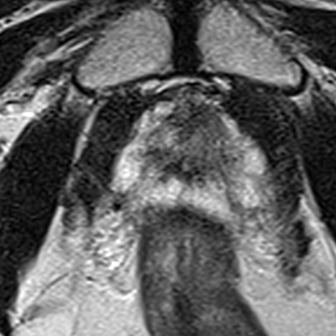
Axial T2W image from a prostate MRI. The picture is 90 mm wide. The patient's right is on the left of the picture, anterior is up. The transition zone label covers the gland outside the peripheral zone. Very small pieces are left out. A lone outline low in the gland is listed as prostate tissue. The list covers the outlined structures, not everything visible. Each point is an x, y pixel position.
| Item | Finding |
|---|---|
| Level | apex |
| Peripheral zone (PZ) | (229, 184) |
| Transition zone | (188, 140) |
| Transition zone share | about 20% of the gland's area |
| Peripheral zone signal | hyperintense to the transition zone |